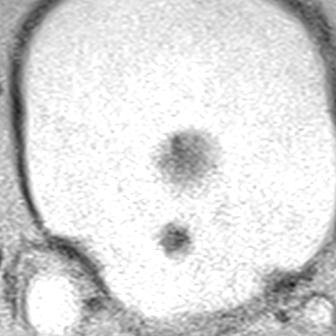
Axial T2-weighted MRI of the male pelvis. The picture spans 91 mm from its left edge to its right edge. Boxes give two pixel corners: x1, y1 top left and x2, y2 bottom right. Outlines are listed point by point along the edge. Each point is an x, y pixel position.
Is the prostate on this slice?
The prostate is not on this slice. The slice is superior to the prostate base.